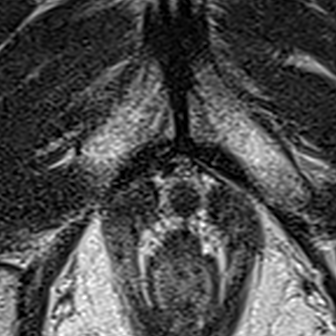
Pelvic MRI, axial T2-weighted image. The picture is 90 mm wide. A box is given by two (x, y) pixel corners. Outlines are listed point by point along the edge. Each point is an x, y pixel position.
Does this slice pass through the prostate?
The prostate is not on this slice. The slice lies below the apex of the gland.